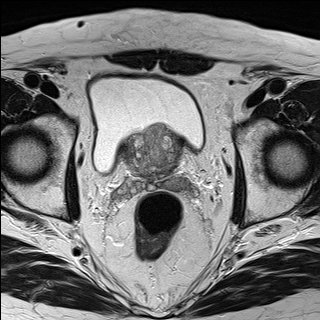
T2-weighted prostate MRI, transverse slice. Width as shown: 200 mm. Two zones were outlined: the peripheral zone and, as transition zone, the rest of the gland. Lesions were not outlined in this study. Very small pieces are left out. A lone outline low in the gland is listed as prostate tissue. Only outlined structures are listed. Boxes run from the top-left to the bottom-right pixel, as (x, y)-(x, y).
Findings: The slice passes through the prostate at the base. Position of the transition zone: box (122, 122)-(182, 177).